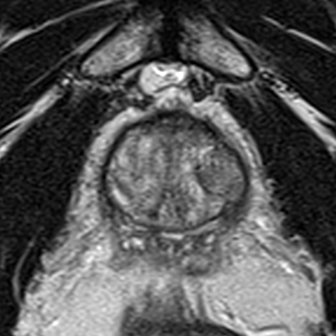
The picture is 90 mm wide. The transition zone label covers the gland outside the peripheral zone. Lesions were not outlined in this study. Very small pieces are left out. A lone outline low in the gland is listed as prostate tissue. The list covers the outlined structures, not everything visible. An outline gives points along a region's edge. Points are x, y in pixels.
Axial T2-weighted MRI of the prostate. The transition zone is at outline 167,109 218,121 248,160 243,205 183,235 134,228 101,186 104,151 119,128.